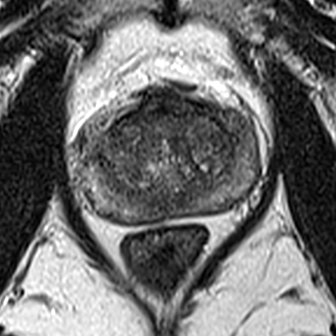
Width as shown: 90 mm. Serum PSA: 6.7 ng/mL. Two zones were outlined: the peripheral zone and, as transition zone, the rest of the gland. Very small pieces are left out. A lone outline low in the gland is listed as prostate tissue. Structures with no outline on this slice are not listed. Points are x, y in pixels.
Axial T2-weighted MRI of the prostate. Level: mid-gland. Position of the peripheral zone: (108, 199). The transition zone (TZ) is at (168, 150). The peripheral zone is hyperintense to the transition zone.